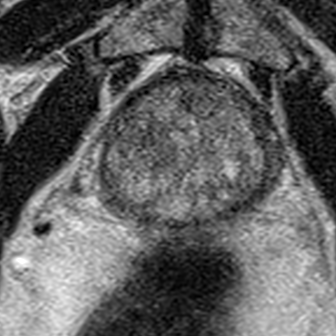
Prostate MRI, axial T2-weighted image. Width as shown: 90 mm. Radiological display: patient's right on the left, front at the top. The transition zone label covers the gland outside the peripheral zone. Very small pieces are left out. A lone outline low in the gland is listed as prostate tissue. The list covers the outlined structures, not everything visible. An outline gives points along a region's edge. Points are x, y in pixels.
Findings: Position of the peripheral zone: outline (270, 187) (271, 194) (264, 206) (244, 226) (217, 237) (168, 237) (134, 228) (117, 216) (106, 193) (106, 189) (137, 216) (175, 226) (189, 226) (229, 219) (260, 200). The transition zone is at outline (181, 72) (234, 82) (273, 129) (275, 184) (224, 223) (150, 223) (103, 188) (101, 147) (118, 116) (153, 83).